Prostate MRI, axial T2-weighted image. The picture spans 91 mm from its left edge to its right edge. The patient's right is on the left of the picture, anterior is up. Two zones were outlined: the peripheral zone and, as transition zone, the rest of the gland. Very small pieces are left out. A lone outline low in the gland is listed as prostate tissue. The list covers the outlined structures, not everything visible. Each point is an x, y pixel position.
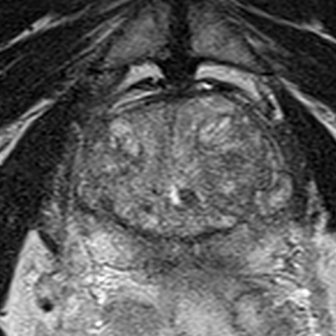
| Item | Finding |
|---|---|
| Peripheral zone (PZ) | (114, 246) |
| Transition zone (TZ) | (187, 168) |